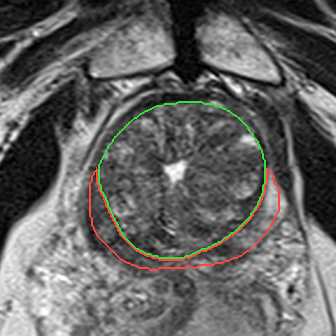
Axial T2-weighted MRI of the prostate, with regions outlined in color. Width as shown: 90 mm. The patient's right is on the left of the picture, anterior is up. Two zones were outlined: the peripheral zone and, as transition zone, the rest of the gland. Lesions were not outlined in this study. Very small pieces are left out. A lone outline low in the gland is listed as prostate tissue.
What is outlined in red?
The peripheral zone.
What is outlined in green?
The transition zone.